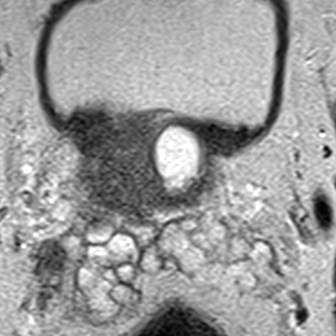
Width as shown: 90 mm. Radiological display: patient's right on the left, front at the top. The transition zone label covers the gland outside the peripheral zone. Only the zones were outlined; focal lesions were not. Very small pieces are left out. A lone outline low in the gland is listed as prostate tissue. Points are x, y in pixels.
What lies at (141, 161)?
The transition zone.
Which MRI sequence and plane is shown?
Prostate MRI, axial T2-weighted image.
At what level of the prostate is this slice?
Base.